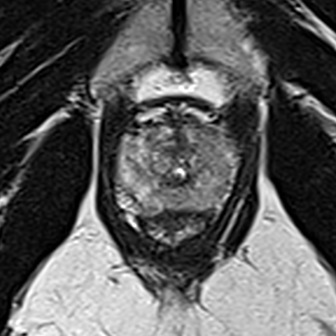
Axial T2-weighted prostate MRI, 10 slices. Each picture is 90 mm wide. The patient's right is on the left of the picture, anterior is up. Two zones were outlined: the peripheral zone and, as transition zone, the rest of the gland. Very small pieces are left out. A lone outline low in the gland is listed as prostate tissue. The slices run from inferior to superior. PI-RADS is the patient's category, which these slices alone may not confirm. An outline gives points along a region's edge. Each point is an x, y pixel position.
Picture 1, apex. Position of the transition zone (TZ): outline (164, 125) (199, 130) (214, 142) (218, 167) (207, 183) (168, 190) (139, 175) (134, 148) (152, 139) (144, 134).
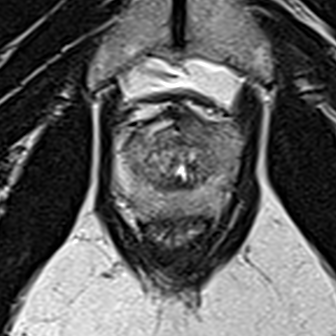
Picture 2, apex. Position of the transition zone (TZ): outline (178, 115) (193, 115) (224, 137) (219, 170) (205, 187) (164, 194) (136, 178) (126, 157) (145, 124).
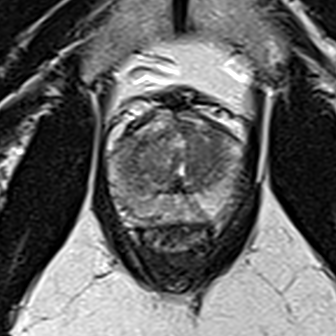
Picture 3, apex. Transition zone (TZ): outline (159, 110) (204, 117) (231, 136) (220, 149) (221, 189) (213, 184) (202, 192) (143, 199) (126, 184) (123, 160) (133, 134).
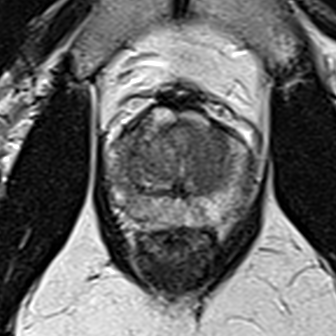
Picture 4, mid-gland. Transition zone (TZ): outline (157, 108) (195, 110) (230, 136) (226, 146) (233, 182) (216, 194) (206, 190) (163, 201) (135, 196) (121, 177) (121, 158) (132, 141) (128, 134).
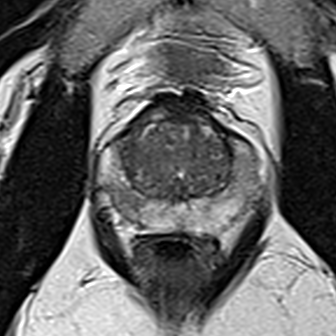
Picture 5, mid-gland. Transition zone (TZ): outline (155, 110) (199, 117) (232, 136) (235, 178) (221, 192) (152, 201) (124, 187) (127, 136).
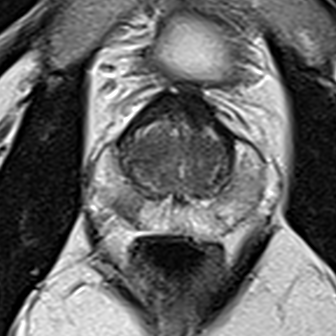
Picture 6, mid-gland. The transition zone (TZ) is at outline (159, 119) (206, 124) (230, 138) (238, 177) (221, 196) (152, 201) (119, 175) (127, 139).
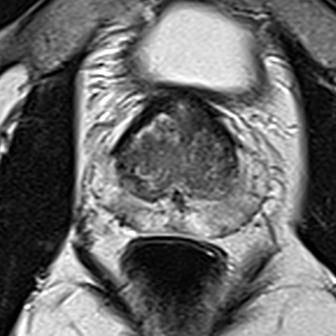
Picture 7, mid-gland. Position of the transition zone (TZ): outline (157, 114) (202, 116) (236, 146) (241, 186) (230, 202) (170, 195) (142, 204) (123, 189) (118, 155).
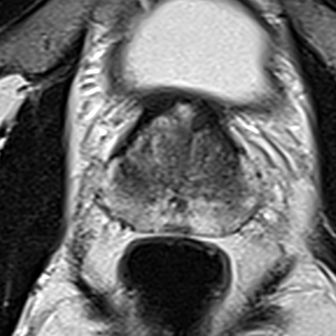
Picture 8, base. Transition zone (TZ): outline (159, 116) (183, 116) (236, 150) (241, 189) (230, 202) (170, 195) (142, 204) (123, 189) (118, 155).
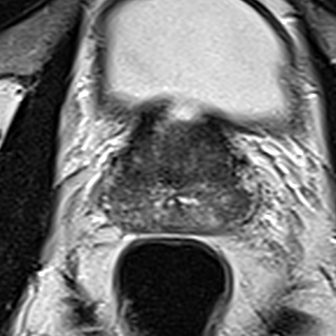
Picture 9, base. Transition zone (TZ): outline (154, 129) (188, 131) (231, 155) (240, 169) (238, 193) (224, 203) (185, 194) (154, 203) (134, 199) (119, 180) (119, 164) (135, 141).
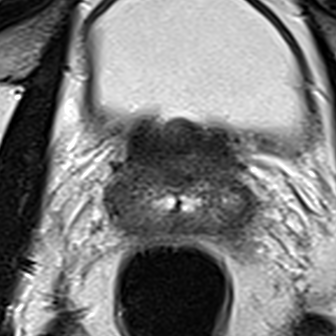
Picture 10, base. The transition zone (TZ) is at outline (143, 158) (199, 158) (239, 188) (226, 202) (203, 195) (138, 202) (120, 184) (118, 172).
At its widest the gland measures about 45 mm transverse by 33 mm anteroposterior. About 60% of the outlined gland is transition zone. About 40% of the outlined gland is peripheral zone. Assessment category: PI-RADS 1 (clinically significant cancer highly unlikely).